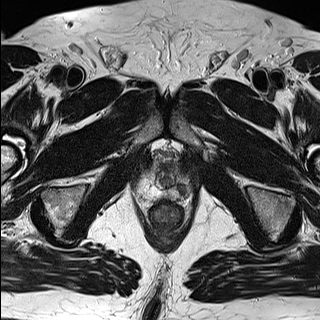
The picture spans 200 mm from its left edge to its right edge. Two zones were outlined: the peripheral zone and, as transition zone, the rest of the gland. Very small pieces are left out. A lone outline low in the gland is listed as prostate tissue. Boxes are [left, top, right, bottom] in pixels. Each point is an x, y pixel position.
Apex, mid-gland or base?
Apex.
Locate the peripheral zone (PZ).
Box [135, 167, 191, 202].
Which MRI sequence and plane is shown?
Axial T2W image from a prostate MRI.
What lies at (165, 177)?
The transition zone.